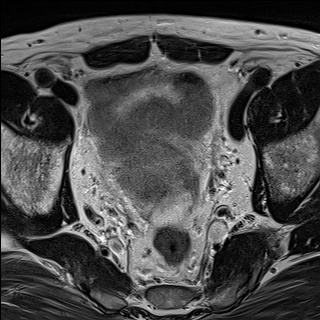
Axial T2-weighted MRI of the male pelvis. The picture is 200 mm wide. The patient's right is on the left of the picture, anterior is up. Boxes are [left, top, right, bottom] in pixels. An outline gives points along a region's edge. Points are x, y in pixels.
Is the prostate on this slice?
No. The slice is superior to the prostate base.